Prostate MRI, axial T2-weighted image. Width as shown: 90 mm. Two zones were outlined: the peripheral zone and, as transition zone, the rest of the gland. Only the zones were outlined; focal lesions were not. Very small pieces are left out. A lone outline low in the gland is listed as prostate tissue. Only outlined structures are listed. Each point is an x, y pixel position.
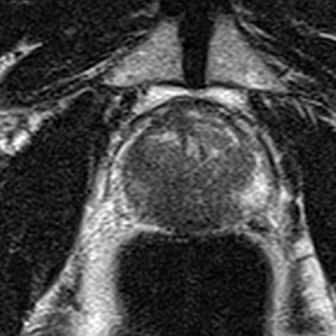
This slice is at the mid-gland. The peripheral zone is at (256, 199). Position of the transition zone: (195, 147).